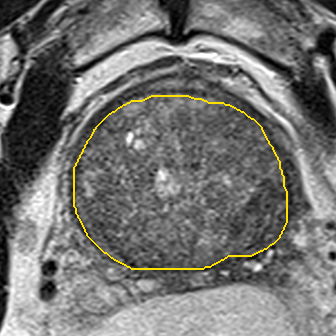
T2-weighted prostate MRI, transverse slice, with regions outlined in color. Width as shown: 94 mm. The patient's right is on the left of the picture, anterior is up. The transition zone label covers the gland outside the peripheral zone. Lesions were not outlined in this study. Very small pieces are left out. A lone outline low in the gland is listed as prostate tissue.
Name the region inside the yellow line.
The transition zone (TZ).